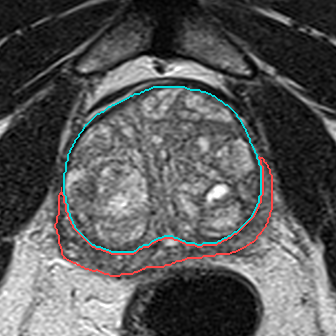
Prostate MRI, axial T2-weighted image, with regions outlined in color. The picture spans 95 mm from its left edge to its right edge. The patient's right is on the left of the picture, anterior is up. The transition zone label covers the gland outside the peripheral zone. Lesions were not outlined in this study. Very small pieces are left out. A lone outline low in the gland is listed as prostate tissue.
- Red: the peripheral zone.
- Outlined in cyan: the transition zone.
This slice is at the mid-gland. On this slice the prostate is 62 mm wide and 54 mm front to back.